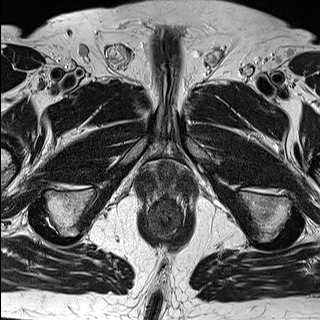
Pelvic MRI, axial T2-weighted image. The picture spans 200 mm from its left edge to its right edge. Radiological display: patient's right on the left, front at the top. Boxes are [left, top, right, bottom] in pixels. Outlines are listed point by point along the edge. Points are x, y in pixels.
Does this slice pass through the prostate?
The prostate is not on this slice. The slice lies below the apex of the gland.